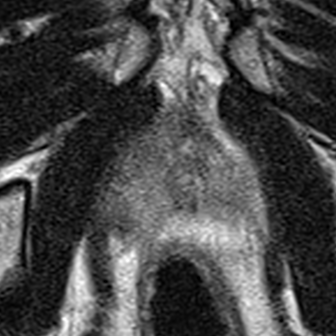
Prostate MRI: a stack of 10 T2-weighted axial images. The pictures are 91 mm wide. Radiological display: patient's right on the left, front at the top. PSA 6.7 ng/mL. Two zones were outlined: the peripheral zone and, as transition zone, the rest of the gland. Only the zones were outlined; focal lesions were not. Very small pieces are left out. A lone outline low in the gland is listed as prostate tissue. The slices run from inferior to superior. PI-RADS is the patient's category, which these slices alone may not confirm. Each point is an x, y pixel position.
Picture 1, apex. Position of the outlined prostate tissue: (186, 172).
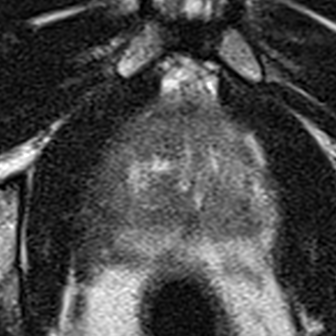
Picture 2, apex. Outlined prostate tissue: (179, 167).
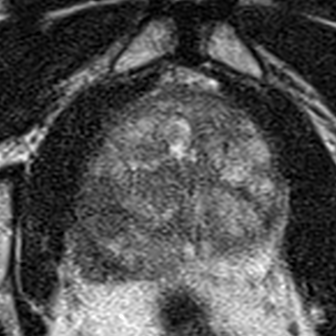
Picture 3, apex. Position of the outlined prostate tissue: (177, 175).
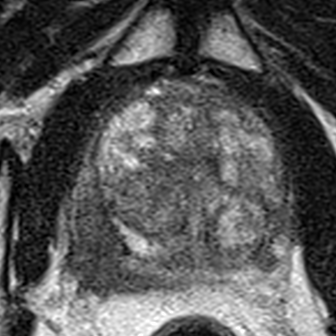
Picture 4. Transition zone (TZ): (184, 174).
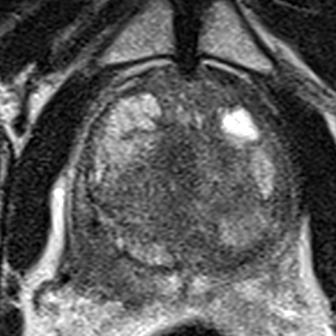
Picture 5. Position of the transition zone (TZ): (186, 172).
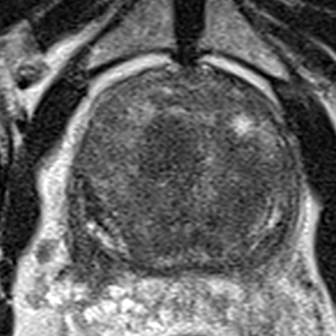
Picture 6. Transition zone (TZ): (184, 171).
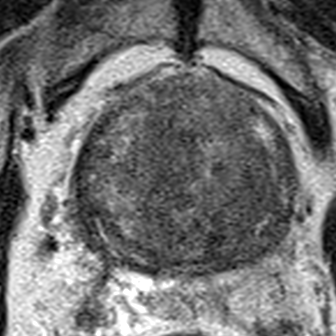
Picture 7, mid-gland. The transition zone (TZ) is at (187, 164).
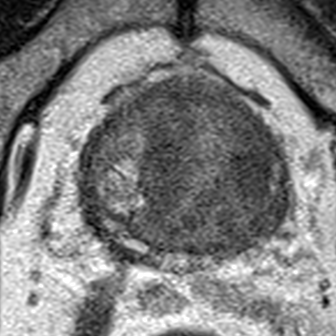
Picture 8, base. Position of the transition zone (TZ): (187, 162).
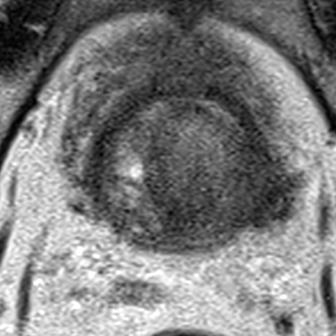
Picture 9, base. Position of the transition zone (TZ): (182, 164).
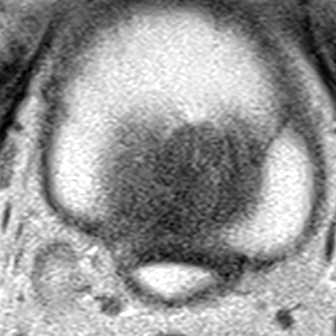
Picture 10, base. The transition zone (TZ) is at (196, 178).
{"gland": "59 x 56 mm (transverse x anteroposterior) at its widest", "PI-RADS": "5 (clinically significant cancer highly likely)"}